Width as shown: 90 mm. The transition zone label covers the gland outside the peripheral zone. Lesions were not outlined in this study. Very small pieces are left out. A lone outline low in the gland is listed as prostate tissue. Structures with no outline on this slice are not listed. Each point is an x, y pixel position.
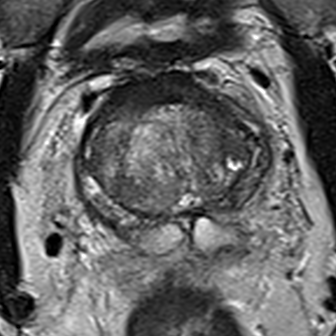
Prostate MRI, axial T2-weighted image. The slice passes through the prostate at the mid-gland. Peripheral zone: right part (101, 199); left part (251, 173). Transition zone (TZ): (164, 152). The gland measures 49 mm transverse by 37 mm anteroposterior on this slice.